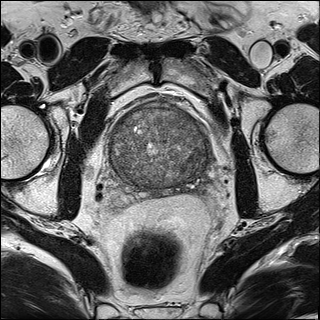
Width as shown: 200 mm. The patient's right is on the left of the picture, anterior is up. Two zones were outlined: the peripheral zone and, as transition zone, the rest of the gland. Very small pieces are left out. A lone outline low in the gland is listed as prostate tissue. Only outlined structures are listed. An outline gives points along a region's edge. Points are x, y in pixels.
Findings: Axial T2W image from a prostate MRI. Transition zone (TZ): outline 144,110 178,113 195,124 206,152 206,168 200,177 169,188 136,188 116,173 110,160 110,142 127,117.